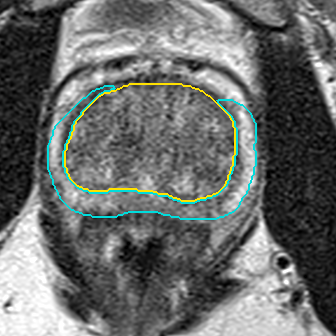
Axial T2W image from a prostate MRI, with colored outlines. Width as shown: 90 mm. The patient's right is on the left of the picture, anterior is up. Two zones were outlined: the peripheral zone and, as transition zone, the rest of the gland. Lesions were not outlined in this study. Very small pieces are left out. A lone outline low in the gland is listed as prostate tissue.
- Outlined in cyan: the peripheral zone (PZ).
- Outlined in yellow: the transition zone (TZ).
On this slice the prostate is 56 mm wide and 37 mm front to back. About 65% of the gland's area here is transition zone.